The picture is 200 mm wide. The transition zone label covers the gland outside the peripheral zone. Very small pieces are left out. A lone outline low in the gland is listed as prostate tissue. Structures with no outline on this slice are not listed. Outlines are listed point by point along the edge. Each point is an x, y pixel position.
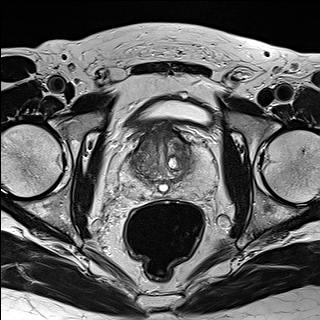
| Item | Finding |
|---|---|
| Study | Prostate MRI, axial T2-weighted image |
| Peripheral zone | outline 190,144 208,148 218,164 217,188 211,196 201,200 176,197 136,201 120,188 119,169 125,156 134,150 133,166 137,175 147,184 159,186 161,192 167,191 168,185 187,169 |
| Transition zone | outline 162,131 175,133 190,143 190,161 175,183 151,186 137,176 133,149 148,135 |
| Gland size | 63 x 44 mm (transverse x anteroposterior) |
| Peripheral zone signal | hyperintense to the transition zone |